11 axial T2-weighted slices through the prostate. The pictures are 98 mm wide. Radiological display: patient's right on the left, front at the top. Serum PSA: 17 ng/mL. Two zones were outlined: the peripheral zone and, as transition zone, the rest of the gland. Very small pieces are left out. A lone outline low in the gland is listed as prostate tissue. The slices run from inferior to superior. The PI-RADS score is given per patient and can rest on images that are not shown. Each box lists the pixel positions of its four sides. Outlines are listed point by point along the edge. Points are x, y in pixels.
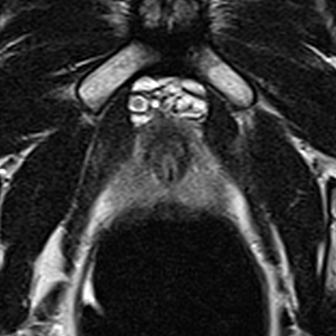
Picture 1, apex. Position of the outlined prostate tissue: box left=118, top=142, right=219, bottom=212.
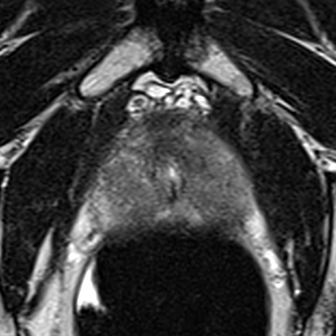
Picture 2, apex. The outlined prostate tissue is at box left=98, top=109, right=251, bottom=230.
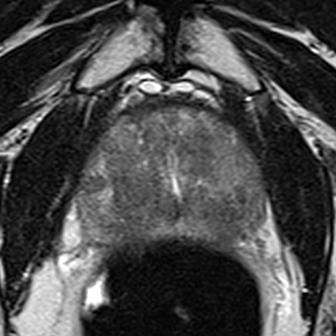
Picture 3, apex. Position of the outlined prostate tissue: box left=77, top=101, right=268, bottom=249.
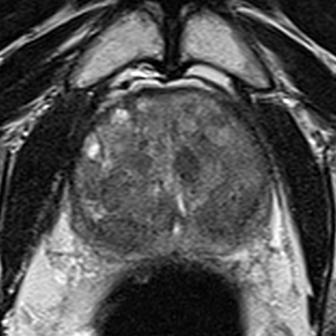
Picture 4, mid-gland. Peripheral zone (PZ): outline (268, 200) (271, 208) (260, 229) (240, 245) (215, 254) (202, 251) (176, 251) (139, 262) (116, 260) (96, 251) (86, 241) (77, 225) (77, 215) (81, 215) (93, 230) (117, 245) (144, 245) (179, 232) (233, 234) (249, 226).
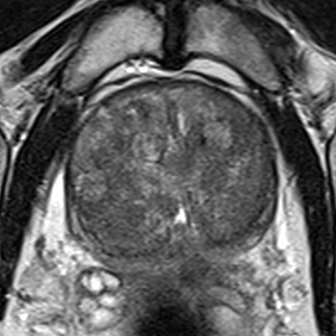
Picture 5, mid-gland. Position of the peripheral zone (PZ): outline (275, 191) (277, 201) (273, 218) (253, 247) (189, 269) (115, 269) (101, 262) (83, 244) (75, 220) (77, 216) (97, 238) (119, 251) (136, 254) (166, 251) (196, 243) (227, 241) (239, 236) (258, 217).
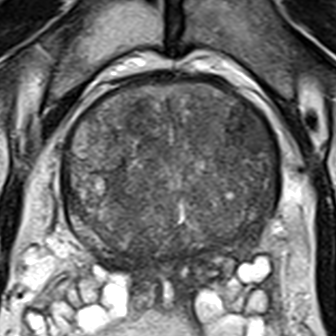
Picture 6. The peripheral zone (PZ) is at outline (71, 205) (79, 211) (92, 231) (110, 249) (135, 263) (120, 264) (108, 260) (94, 251) (75, 228) (70, 215).
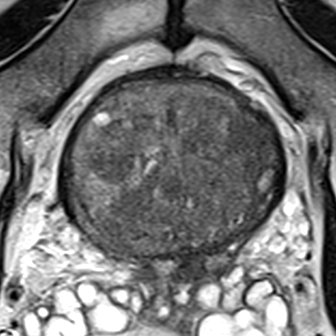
Picture 7. Position of the transition zone: box left=62, top=66, right=284, bottom=256.
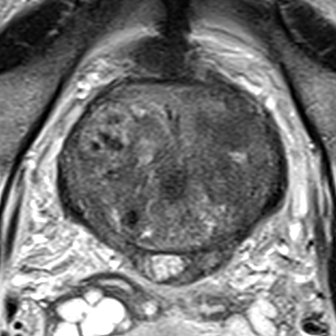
Picture 8. Transition zone: box left=64, top=77, right=286, bottom=256.
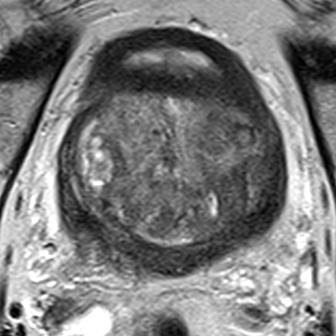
Picture 9, base. Transition zone: box left=75, top=88, right=277, bottom=245.
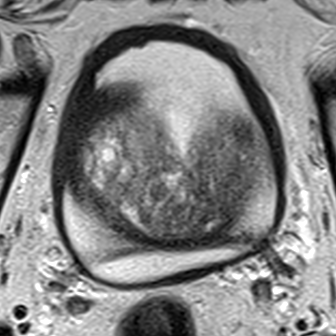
Picture 10, base. The transition zone is at box left=83, top=103, right=256, bottom=236.
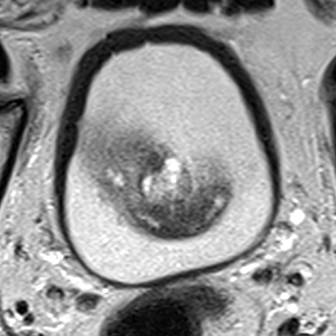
Picture 11, base. The transition zone is at box left=122, top=146, right=228, bottom=234.
- Largest cross-section: about 62 x 55 mm (transverse x anteroposterior).
- PI-RADS 2: clinically significant cancer unlikely.